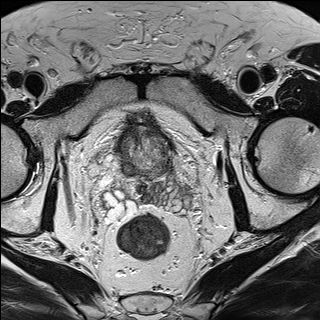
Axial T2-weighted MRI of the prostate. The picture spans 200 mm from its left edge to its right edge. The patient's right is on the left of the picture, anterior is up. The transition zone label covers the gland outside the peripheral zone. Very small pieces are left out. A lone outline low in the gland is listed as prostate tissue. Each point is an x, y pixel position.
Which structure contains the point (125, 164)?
The peripheral zone.
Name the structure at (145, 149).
The transition zone.